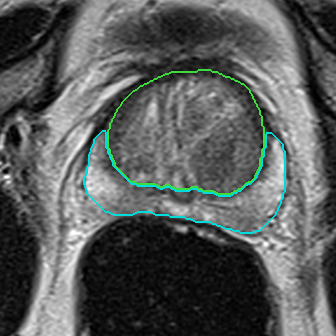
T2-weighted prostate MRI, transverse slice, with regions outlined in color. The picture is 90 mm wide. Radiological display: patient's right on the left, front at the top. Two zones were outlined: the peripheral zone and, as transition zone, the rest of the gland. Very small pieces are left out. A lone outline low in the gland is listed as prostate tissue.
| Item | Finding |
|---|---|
| Cyan | peripheral zone (PZ) |
| Green | transition zone |
Level: mid-gland. On this slice the prostate is 54 mm wide and 44 mm front to back. The transition zone makes up about 65% of the gland's cross-section.